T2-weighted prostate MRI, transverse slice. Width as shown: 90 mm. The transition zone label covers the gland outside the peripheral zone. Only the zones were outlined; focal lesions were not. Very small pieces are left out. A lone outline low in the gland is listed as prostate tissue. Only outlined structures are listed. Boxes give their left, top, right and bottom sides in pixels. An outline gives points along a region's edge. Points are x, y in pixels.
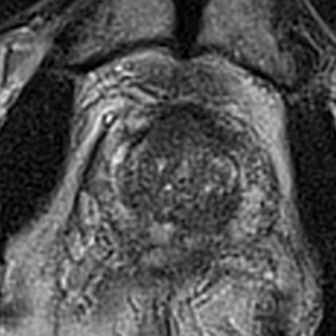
- The slice passes through the prostate at the mid-gland.
- Position of the peripheral zone (PZ): outline (136, 126) (143, 127) (121, 165) (124, 197) (131, 207) (181, 233) (215, 233) (221, 230) (229, 222) (238, 202) (238, 172) (232, 157) (236, 144) (252, 159) (261, 179) (261, 209) (255, 221) (243, 233) (201, 248) (180, 248) (161, 239) (139, 236) (121, 227) (104, 198) (100, 173) (109, 147).
- Position of the transition zone (TZ): box left=121, top=117, right=238, bottom=233.
- The peripheral zone has higher T2 signal than the transition zone.